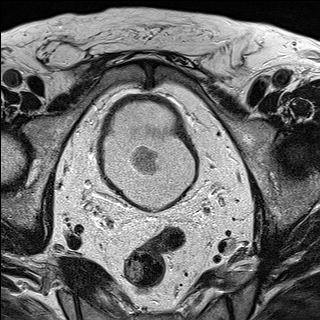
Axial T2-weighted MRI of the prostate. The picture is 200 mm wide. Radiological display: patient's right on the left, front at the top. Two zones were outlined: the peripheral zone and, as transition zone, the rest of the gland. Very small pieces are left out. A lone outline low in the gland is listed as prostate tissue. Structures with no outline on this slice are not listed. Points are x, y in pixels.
- The slice passes through the prostate at the base.
- Position of the transition zone: (144, 160).